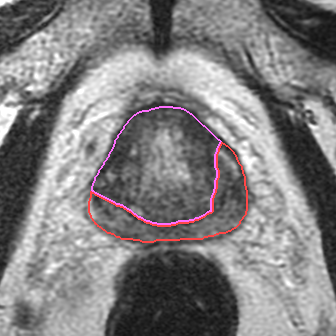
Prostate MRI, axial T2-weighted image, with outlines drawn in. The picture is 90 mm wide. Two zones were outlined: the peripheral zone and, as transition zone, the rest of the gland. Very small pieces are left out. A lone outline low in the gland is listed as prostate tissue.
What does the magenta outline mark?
The transition zone.
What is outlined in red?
The peripheral zone.
Level: mid-gland. The transition zone makes up about 65% of the gland's cross-section.